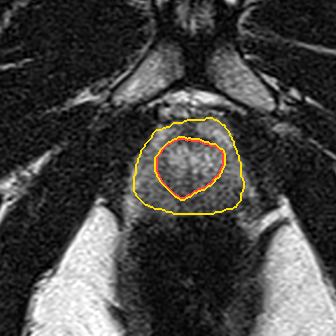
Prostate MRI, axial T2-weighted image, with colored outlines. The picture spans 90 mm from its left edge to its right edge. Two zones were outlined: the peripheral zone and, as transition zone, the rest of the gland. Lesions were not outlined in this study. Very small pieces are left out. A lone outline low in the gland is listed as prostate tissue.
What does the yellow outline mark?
The peripheral zone (PZ).
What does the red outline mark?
The transition zone.